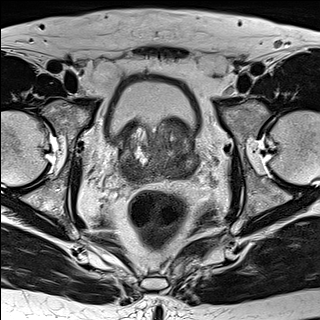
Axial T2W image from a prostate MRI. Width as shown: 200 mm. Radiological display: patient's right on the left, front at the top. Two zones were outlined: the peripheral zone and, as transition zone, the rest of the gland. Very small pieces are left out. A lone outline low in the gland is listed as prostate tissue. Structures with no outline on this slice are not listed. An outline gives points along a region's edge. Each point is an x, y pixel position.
Level: base. Position of the transition zone (TZ): outline 164,123 184,129 195,150 195,168 182,179 132,180 121,166 121,151 127,137 138,126 154,131.